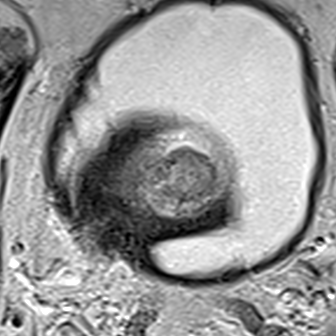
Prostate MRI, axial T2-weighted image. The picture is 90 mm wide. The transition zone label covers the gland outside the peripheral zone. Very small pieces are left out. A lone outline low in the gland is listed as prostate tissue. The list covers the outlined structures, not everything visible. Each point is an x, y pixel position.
{"level": "base", "transition zone": "(178, 172)"}